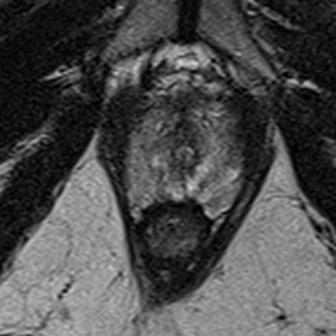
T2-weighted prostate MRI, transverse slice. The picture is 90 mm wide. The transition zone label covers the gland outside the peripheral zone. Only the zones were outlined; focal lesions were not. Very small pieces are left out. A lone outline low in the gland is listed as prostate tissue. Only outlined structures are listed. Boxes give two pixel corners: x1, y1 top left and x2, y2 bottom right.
Level: apex. Peripheral zone (PZ): box x1=127 y1=100 x2=239 y2=200. The transition zone is at box x1=160 y1=102 x2=204 y2=174. The gland measures 30 mm transverse by 27 mm anteroposterior on this slice. The peripheral zone is hyperintense to the transition zone.